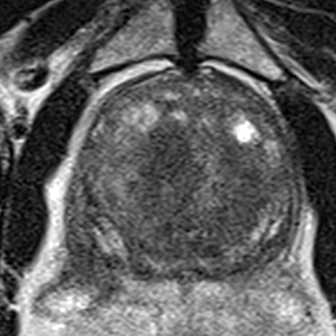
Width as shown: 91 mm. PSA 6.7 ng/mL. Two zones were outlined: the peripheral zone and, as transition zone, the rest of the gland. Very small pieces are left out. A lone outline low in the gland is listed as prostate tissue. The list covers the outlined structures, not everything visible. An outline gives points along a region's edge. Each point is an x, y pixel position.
- Axial T2W image from a prostate MRI.
- The transition zone is at outline 171,67 206,67 248,88 275,113 291,147 293,204 282,237 228,272 134,268 93,236 81,207 79,159 93,117 120,88.